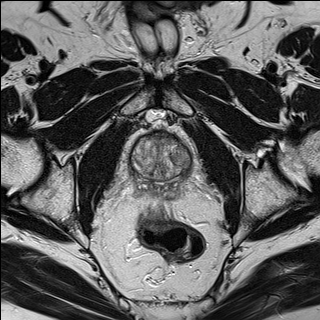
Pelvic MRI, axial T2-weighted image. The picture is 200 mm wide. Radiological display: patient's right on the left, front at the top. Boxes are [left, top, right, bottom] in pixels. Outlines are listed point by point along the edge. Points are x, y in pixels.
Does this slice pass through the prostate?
Yes.
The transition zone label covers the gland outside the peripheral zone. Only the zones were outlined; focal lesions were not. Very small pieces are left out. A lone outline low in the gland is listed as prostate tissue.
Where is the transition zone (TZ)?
(157, 156).